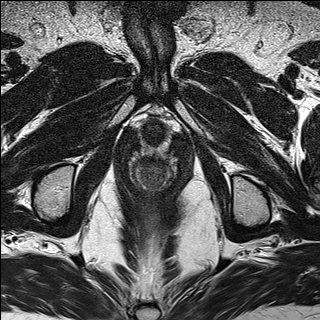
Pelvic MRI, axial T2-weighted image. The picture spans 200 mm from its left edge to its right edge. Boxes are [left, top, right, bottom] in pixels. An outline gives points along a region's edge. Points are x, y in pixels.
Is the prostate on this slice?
This slice does not pass through the prostate. The slice is inferior to the prostate apex.